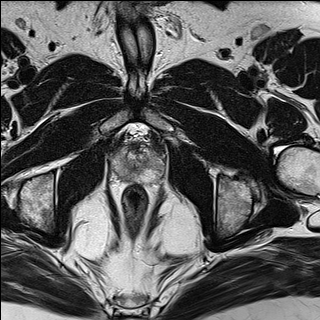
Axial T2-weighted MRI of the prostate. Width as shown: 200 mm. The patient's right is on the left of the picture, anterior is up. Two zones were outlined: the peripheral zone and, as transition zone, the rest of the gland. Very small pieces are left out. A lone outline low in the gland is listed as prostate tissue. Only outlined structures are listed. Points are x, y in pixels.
Position of the peripheral zone: (154, 170). The transition zone (TZ) is at (136, 161). The gland measures 34 mm transverse by 26 mm anteroposterior on this slice. The transition zone makes up about 30% of the gland's cross-section.